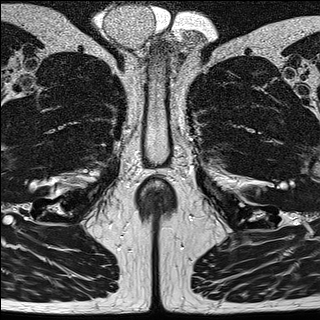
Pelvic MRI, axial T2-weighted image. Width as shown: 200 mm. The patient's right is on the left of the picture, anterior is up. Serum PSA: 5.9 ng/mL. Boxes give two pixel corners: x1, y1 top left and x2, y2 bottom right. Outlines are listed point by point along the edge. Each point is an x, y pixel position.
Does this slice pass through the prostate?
No. The slice is inferior to the prostate apex.